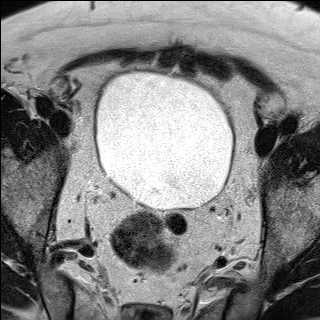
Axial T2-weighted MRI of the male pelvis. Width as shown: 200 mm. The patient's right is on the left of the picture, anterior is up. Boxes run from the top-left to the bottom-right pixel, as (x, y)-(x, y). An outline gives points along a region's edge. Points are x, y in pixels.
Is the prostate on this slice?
No. The slice is superior to the prostate base.